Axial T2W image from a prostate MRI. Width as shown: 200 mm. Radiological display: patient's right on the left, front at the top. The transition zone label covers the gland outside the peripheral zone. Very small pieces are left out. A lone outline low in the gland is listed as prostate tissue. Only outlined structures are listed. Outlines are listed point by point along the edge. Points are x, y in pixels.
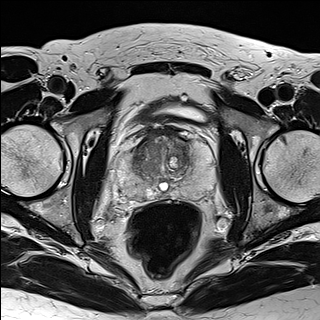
{"level": "mid-gland", "peripheral zone": "outline (187, 139) (200, 140) (210, 148) (215, 168) (213, 191) (197, 201) (175, 198) (138, 201) (126, 195) (117, 180) (117, 162) (124, 151) (138, 146) (134, 158) (137, 172) (151, 182) (160, 183) (160, 188) (165, 191) (167, 183) (181, 179) (189, 169) (191, 154)", "transition zone (TZ)": "outline (162, 134) (187, 138) (191, 147) (190, 170) (177, 183) (150, 183) (133, 167) (136, 147)", "peripheral zone signal": "hyperintense to the transition zone"}